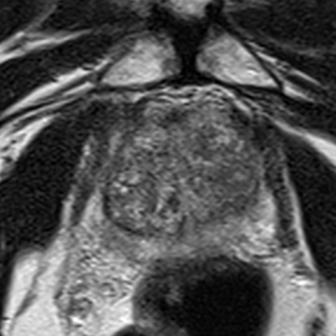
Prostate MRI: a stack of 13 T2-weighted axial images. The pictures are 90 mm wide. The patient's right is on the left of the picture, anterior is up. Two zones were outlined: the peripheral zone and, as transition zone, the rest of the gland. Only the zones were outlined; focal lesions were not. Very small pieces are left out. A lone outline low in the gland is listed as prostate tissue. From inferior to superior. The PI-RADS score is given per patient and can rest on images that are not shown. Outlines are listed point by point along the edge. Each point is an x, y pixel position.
Picture 1, apex. Position of the peripheral zone: outline 260,174 268,212 251,236 227,248 186,250 144,262 114,247 98,224 98,199 104,188 114,216 140,234 164,236 211,224 231,215 247,200.
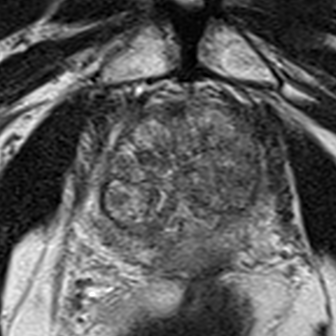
Picture 2, mid-gland. The peripheral zone is at outline 262,172 271,193 268,221 242,252 220,262 185,269 140,266 120,255 98,231 96,206 101,195 117,223 141,238 178,238 213,229 231,220 252,199.
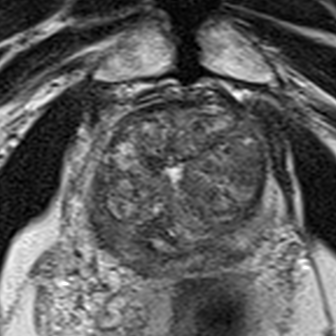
Picture 3, mid-gland. Position of the peripheral zone: outline 265,180 270,180 273,188 273,216 263,236 237,259 203,269 150,271 133,266 112,252 93,216 100,182 100,194 110,214 132,238 160,252 179,255 212,241 244,219 259,197.
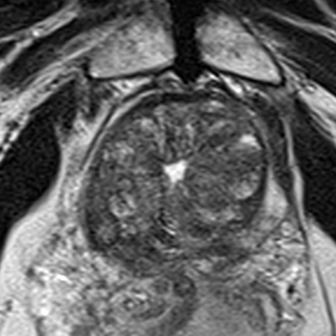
Picture 4, mid-gland. Position of the peripheral zone: outline 97,167 100,190 121,234 137,250 160,259 189,257 220,243 237,231 259,204 266,183 266,168 275,176 275,183 280,188 280,212 268,233 238,259 196,269 139,269 121,261 96,236 91,226 89,183.
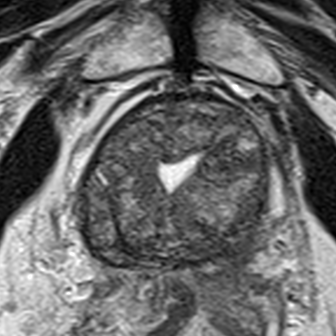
Picture 5, mid-gland. Position of the peripheral zone: outline 269,166 275,169 282,185 282,212 273,228 241,255 207,264 151,269 113,257 96,243 91,233 89,185 95,174 114,225 121,239 132,250 146,257 171,262 205,255 229,243 254,218 264,197.
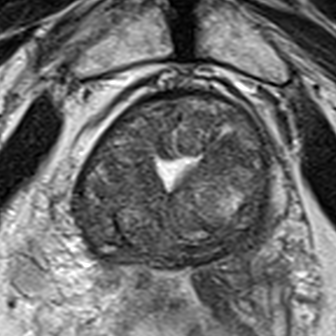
Picture 6, mid-gland. Peripheral zone: outline 264,148 275,157 282,174 282,210 273,226 261,238 225,257 204,264 140,266 104,255 86,233 84,192 93,170 114,229 128,248 155,259 192,259 216,252 239,238 252,225 261,209 266,194.
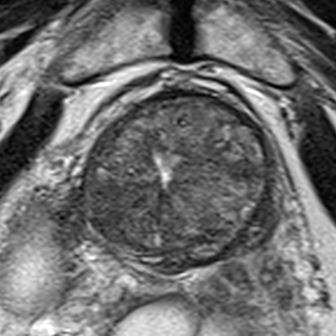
Picture 7. The transition zone is at outline 173,95 208,97 239,112 267,162 262,212 246,236 211,258 181,263 119,246 92,205 92,165 104,136 136,107.
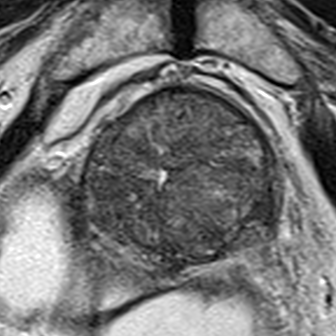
Picture 8. Position of the transition zone: outline 175,92 210,97 246,119 270,171 267,200 246,236 185,264 126,251 92,207 92,165 109,128 139,104.
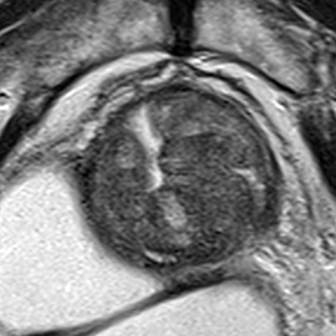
Picture 9. The transition zone is at outline 175,92 236,110 261,138 270,175 254,227 196,261 121,247 98,222 91,192 108,130 135,106.
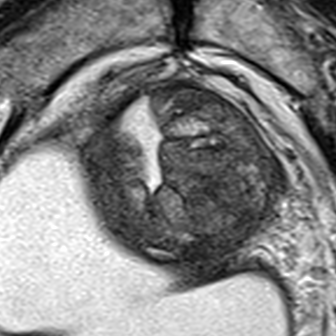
Picture 10, base. Position of the transition zone: outline 181,94 244,117 268,169 268,198 252,228 195,259 120,242 96,196 110,133 137,108.
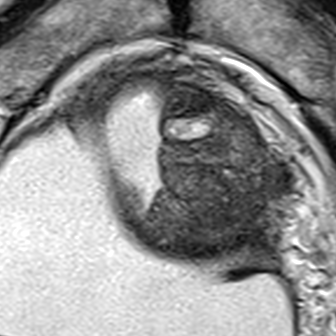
Picture 11, base. Position of the transition zone: outline 187,99 229,109 263,155 255,216 196,254 162,246 152,219 164,129.
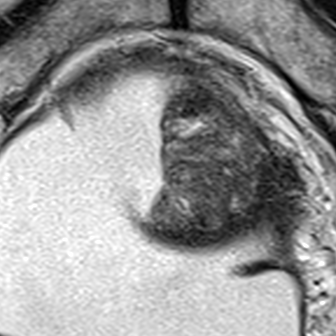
Picture 12, base. Transition zone: outline 189,104 233,116 258,155 251,198 230,218 195,230 173,225 162,209 169,125.
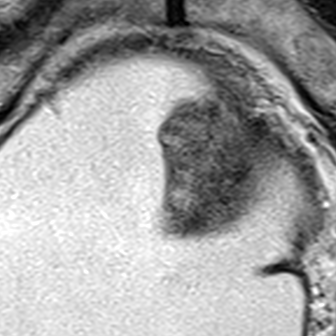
Picture 13, base. Transition zone: outline 197,110 233,122 245,141 245,160 233,182 203,205 180,210 173,203 175,139 182,120.
At its widest the gland measures about 53 mm transverse by 45 mm anteroposterior. The transition zone accounts for about 90% of the outlined gland volume. PI-RADS 2: clinically significant cancer unlikely.